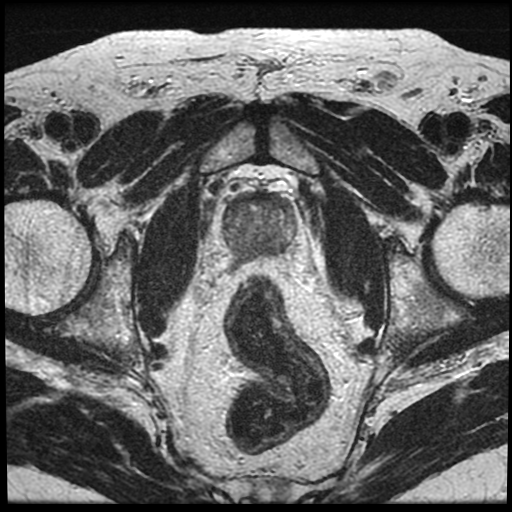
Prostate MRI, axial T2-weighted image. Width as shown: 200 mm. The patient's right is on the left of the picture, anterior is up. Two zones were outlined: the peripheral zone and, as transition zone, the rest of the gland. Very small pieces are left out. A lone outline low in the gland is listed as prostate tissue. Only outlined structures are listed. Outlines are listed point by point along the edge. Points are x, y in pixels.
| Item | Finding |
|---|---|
| Transition zone (TZ) | outline 251,193 278,195 293,210 291,239 275,254 247,257 227,242 225,211 |